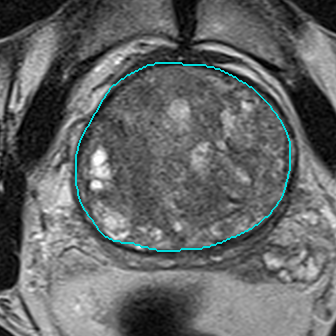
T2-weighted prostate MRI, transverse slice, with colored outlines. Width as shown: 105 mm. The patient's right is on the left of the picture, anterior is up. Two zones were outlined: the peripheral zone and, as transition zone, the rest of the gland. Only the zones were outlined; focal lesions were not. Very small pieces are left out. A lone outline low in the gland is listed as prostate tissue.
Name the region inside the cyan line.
The transition zone (TZ).